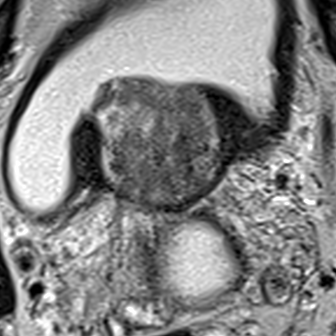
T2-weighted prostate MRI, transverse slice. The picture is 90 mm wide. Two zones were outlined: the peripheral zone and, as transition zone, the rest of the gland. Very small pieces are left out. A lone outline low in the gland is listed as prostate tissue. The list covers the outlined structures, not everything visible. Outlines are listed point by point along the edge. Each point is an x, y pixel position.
Position of the transition zone (TZ): outline 128,75 195,86 216,104 221,162 201,194 155,207 105,177 96,107.